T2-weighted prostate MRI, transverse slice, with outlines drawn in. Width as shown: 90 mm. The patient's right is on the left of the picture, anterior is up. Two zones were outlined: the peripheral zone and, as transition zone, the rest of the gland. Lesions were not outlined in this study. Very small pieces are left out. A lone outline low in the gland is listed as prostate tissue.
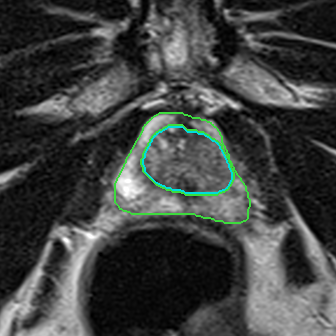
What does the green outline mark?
The peripheral zone (PZ).
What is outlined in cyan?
The transition zone.
On this slice the prostate is 37 mm wide and 30 mm front to back. The peripheral zone is hyperintense to the transition zone.